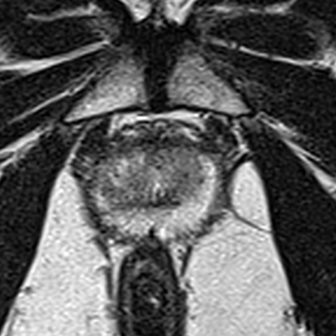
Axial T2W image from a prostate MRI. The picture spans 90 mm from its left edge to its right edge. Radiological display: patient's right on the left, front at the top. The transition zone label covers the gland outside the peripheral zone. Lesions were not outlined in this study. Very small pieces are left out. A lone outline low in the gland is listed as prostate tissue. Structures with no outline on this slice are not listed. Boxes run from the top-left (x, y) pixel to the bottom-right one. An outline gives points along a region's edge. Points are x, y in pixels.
- This slice is at the apex.
- The peripheral zone (PZ) is at outline 196,150 212,162 217,172 217,190 209,210 181,233 165,240 117,233 93,207 91,180 95,174 98,187 118,205 162,207 185,200 200,180.
- The transition zone (TZ) is at box (95, 144) to (200, 207).
- The peripheral zone is hyperintense to the transition zone.